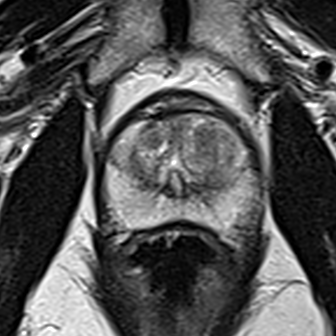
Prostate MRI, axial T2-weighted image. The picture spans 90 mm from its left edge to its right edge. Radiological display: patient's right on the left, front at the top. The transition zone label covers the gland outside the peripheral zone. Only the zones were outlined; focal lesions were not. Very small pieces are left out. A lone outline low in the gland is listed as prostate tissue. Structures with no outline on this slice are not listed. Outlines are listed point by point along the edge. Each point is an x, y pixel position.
Findings: The slice passes through the prostate at the mid-gland. Peripheral zone (PZ): outline (143, 119) (146, 123) (134, 142) (136, 173) (154, 194) (179, 198) (228, 184) (252, 161) (260, 185) (255, 212) (230, 229) (213, 229) (190, 217) (173, 217) (150, 226) (130, 226) (115, 219) (101, 195) (101, 176) (120, 133). The transition zone is at outline (177, 111) (209, 113) (241, 136) (252, 158) (236, 180) (180, 199) (160, 199) (140, 182) (135, 136) (151, 116). The gland measures 43 mm transverse by 31 mm anteroposterior on this slice. The peripheral zone has higher T2 signal than the transition zone.